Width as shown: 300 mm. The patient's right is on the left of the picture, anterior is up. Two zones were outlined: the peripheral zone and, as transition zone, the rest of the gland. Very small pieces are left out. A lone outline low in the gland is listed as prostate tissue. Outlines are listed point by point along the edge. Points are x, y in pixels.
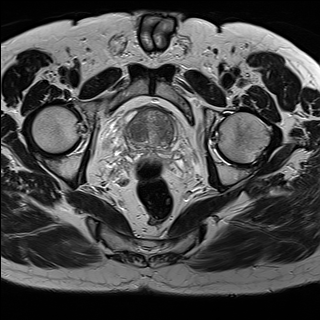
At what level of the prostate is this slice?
Mid-gland.
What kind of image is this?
Prostate MRI, axial T2-weighted image.
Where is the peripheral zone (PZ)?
Outline (139, 108) (138, 110) (139, 113) (128, 124) (127, 127) (127, 132) (130, 138) (136, 144) (141, 146) (153, 147) (160, 145) (162, 146) (168, 145) (173, 140) (174, 137) (174, 131) (172, 125) (172, 121) (171, 118) (168, 114) (174, 119) (177, 127) (176, 140) (170, 147) (163, 150) (154, 150) (153, 149) (137, 150) (131, 148) (127, 144) (123, 134) (124, 122) (126, 117) (132, 111).
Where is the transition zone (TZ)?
Outline (145, 106) (158, 108) (171, 117) (174, 138) (169, 145) (140, 146) (128, 136) (128, 123) (138, 112) (137, 109).